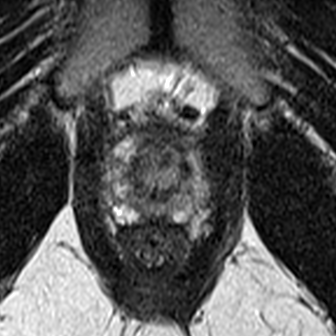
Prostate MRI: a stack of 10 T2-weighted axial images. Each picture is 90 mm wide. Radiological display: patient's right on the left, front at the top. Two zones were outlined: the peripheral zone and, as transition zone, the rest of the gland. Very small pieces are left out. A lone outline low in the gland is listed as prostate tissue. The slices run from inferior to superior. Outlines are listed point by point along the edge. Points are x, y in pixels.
Picture 1, apex. Position of the transition zone (TZ): outline 141,143 170,145 188,160 184,186 173,198 152,200 133,187 130,171.
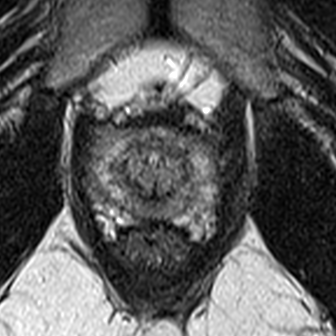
Picture 2, apex. The transition zone (TZ) is at outline 135,126 161,126 195,144 186,157 186,182 172,196 151,198 126,183 121,158.
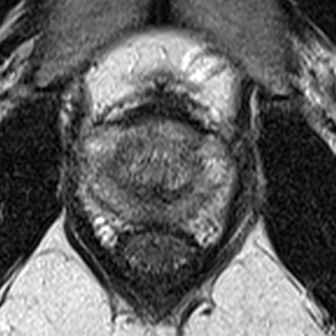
Picture 3, apex. Transition zone (TZ): outline 149,119 177,119 200,133 202,173 172,203 132,196 114,178 125,128.
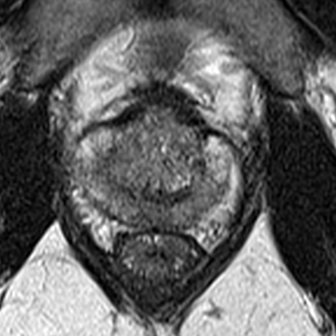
Picture 4, mid-gland. Transition zone (TZ): outline 151,110 205,136 200,178 175,203 145,200 112,173 121,127.
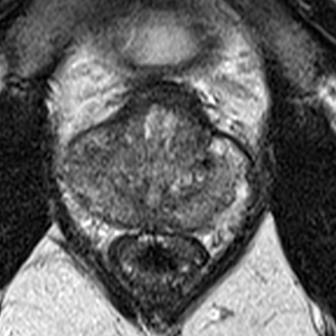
Picture 5, mid-gland. Position of the transition zone (TZ): outline 146,108 175,110 215,133 202,184 168,205 124,196 105,169 116,123.
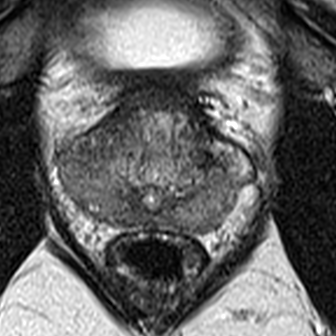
Picture 6, mid-gland. The transition zone (TZ) is at outline 146,104 193,114 217,142 208,181 163,211 131,206 99,173 108,118.
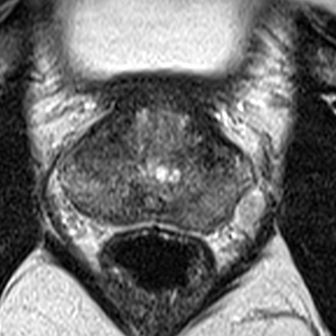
Picture 7, mid-gland. Position of the transition zone (TZ): outline 137,104 182,111 239,158 182,208 134,206 71,153.
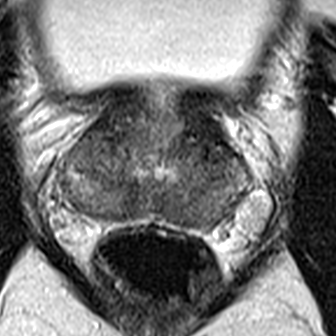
Picture 8, base. The transition zone (TZ) is at outline 132,115 178,122 228,150 230,162 189,203 125,205 69,158.
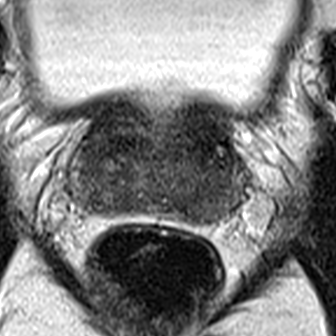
Picture 9, base. The transition zone (TZ) is at outline 154,130 201,144 238,174 239,195 220,218 104,211 82,196 78,170 92,148.
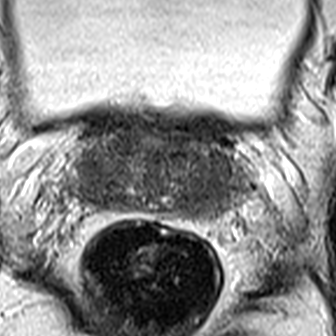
Picture 10, base. Transition zone (TZ): outline 132,133 212,147 230,163 230,187 196,210 109,210 84,190 81,174 95,150.
Summary: Largest cross-section: about 52 x 33 mm (transverse x anteroposterior). The transition zone accounts for about 65% of the outlined gland volume. About 35% of the outlined gland is peripheral zone.